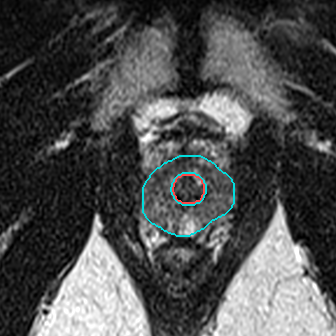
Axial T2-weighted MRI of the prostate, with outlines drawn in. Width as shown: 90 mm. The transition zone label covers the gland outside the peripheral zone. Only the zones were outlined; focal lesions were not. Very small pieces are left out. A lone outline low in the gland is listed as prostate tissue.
- The cyan line outlines the peripheral zone.
- Red: the transition zone.
Level: apex. The gland measures 25 mm transverse by 22 mm anteroposterior on this slice. The transition zone makes up about 15% of the gland's cross-section.